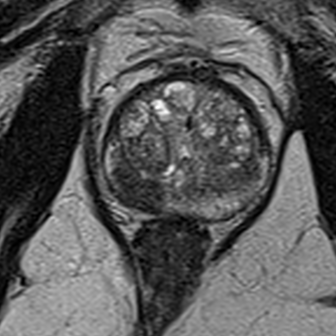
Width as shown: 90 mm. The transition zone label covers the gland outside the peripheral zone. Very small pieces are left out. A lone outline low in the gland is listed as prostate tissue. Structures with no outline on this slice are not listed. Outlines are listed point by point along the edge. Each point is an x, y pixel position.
Axial T2-weighted MRI of the prostate. The slice passes through the prostate at the mid-gland. The peripheral zone is at outline 111,129 125,159 157,184 197,184 214,177 242,161 259,134 267,152 265,175 257,191 234,214 149,212 125,202 111,186 106,174 106,143. Transition zone: outline 165,79 230,91 260,129 253,154 198,186 167,188 138,176 110,124. On this slice the prostate is 43 mm wide and 36 mm front to back.